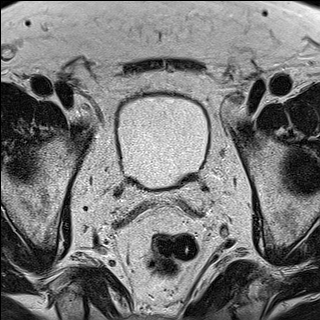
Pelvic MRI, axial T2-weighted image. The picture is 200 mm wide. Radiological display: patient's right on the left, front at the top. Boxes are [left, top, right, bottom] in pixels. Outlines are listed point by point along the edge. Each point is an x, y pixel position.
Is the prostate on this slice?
No. The slice is superior to the prostate base.